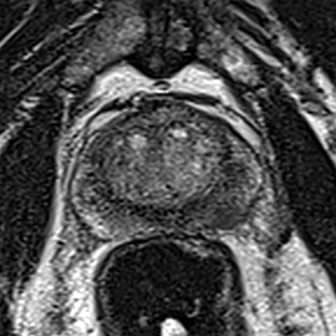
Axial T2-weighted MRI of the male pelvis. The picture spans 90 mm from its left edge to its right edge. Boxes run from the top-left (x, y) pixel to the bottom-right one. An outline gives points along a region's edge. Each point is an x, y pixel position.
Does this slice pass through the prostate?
Yes.
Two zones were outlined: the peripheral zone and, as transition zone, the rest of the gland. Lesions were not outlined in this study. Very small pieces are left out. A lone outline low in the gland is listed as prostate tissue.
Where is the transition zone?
Outline 166,117 218,128 227,149 223,178 179,208 127,208 104,185 97,157 122,129.
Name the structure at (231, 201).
The peripheral zone.
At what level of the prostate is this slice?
Mid-gland.